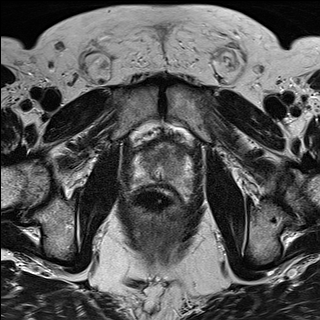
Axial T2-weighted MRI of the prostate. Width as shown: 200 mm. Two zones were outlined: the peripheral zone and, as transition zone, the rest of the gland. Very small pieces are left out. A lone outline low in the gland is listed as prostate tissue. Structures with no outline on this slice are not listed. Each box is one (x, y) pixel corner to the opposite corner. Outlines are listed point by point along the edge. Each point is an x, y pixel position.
The slice passes through the prostate at the apex. The peripheral zone (PZ) is at outline 141,149 149,150 145,156 144,164 149,173 156,180 169,180 175,178 180,173 184,165 184,157 182,152 186,153 192,160 193,171 191,176 177,186 161,183 148,184 140,182 135,177 133,172 133,157 134,154. Position of the transition zone: box (144, 144) to (184, 181). The gland measures 38 mm transverse by 26 mm anteroposterior on this slice. The peripheral zone is hyperintense to the transition zone.